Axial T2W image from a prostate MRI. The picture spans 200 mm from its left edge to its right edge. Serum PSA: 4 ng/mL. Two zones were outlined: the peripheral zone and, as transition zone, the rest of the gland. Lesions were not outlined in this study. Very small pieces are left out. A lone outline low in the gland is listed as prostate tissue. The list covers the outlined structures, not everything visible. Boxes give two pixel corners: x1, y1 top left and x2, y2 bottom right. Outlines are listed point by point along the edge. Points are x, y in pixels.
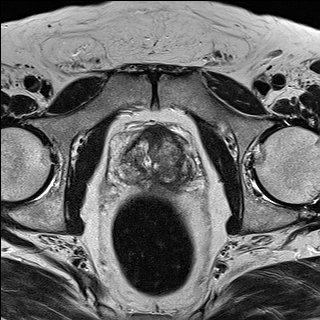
- This slice is at the base.
- Position of the peripheral zone: outline 141,130 145,130 126,156 128,163 159,182 173,183 177,181 182,176 186,168 186,159 173,134 174,133 185,140 192,152 194,161 193,177 183,191 175,192 166,187 155,184 126,185 110,173 108,169 108,160 110,142 112,138 119,133 130,133.
- Position of the transition zone: box x1=126 y1=127 x2=186 y2=183.
- The gland measures 54 mm transverse by 41 mm anteroposterior on this slice.
- About 55% of the gland's area here is transition zone.
- The peripheral zone is hyperintense to the transition zone.